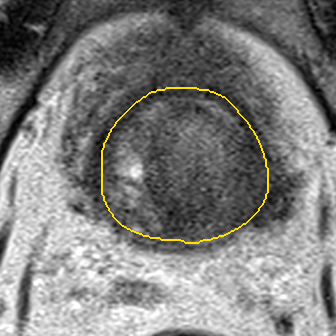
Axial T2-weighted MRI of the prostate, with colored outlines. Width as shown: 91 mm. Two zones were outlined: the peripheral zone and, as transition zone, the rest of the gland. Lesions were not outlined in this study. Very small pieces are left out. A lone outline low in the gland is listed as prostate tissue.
Outlines: Outlined in yellow: the transition zone.
The slice passes through the prostate at the base.